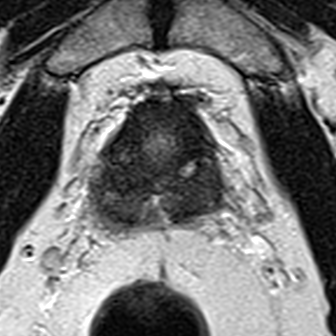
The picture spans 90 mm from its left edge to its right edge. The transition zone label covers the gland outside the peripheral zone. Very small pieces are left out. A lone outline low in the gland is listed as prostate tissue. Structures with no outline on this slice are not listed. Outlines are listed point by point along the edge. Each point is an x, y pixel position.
- Axial T2W image from a prostate MRI.
- The peripheral zone is at outline (212, 149) (220, 194) (194, 216) (177, 223) (111, 221) (94, 204) (92, 177) (97, 166) (114, 186) (157, 193) (191, 176).
- The transition zone is at outline (144, 103) (187, 106) (213, 148) (193, 177) (158, 194) (113, 187) (97, 169).
- On this slice the prostate is 34 mm wide and 32 mm front to back.
- The transition zone makes up about 60% of the gland's cross-section.